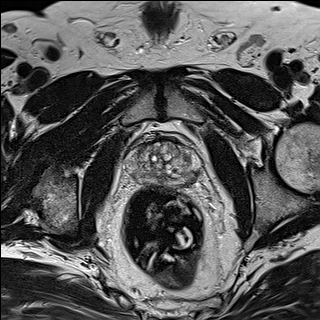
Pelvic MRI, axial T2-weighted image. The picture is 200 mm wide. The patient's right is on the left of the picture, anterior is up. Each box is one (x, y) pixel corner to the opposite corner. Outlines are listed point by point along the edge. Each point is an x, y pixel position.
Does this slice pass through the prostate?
Yes.
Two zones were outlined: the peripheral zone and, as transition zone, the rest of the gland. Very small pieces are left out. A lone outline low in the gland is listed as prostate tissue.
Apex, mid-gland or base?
Mid-gland.
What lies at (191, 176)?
The peripheral zone.
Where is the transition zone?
Box (136, 141) to (193, 181).